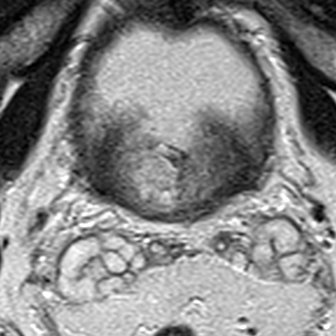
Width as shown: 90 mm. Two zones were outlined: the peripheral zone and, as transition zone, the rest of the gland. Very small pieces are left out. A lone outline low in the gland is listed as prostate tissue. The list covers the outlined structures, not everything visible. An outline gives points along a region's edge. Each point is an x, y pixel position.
{"study": "Prostate MRI, axial T2-weighted image", "level": "base", "transition zone (TZ)": "outline (151, 141) (183, 146) (205, 166) (211, 187) (195, 208) (158, 213) (126, 194) (120, 167)"}